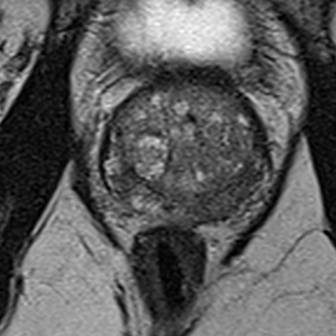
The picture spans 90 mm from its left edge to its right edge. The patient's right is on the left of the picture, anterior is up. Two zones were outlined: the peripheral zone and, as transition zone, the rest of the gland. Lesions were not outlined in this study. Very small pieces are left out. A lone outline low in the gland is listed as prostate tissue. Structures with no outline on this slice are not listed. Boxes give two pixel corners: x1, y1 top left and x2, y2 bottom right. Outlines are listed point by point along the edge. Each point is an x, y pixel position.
Prostate MRI, axial T2-weighted image. Level: mid-gland. The peripheral zone is at outline 111,131 125,164 147,186 161,193 191,195 219,186 241,166 257,140 262,149 262,172 246,200 227,216 198,219 175,212 145,212 123,202 106,178 104,156. Transition zone: box x1=112 y1=81 x2=257 y2=195.